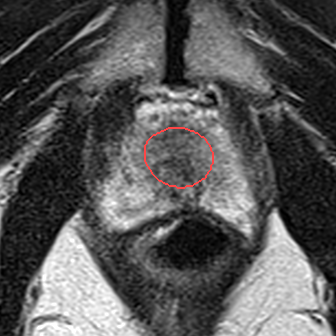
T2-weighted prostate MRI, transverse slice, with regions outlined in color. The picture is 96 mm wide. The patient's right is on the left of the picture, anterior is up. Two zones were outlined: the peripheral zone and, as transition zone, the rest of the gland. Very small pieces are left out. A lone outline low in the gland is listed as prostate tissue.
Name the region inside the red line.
Prostate tissue.
Level: apex.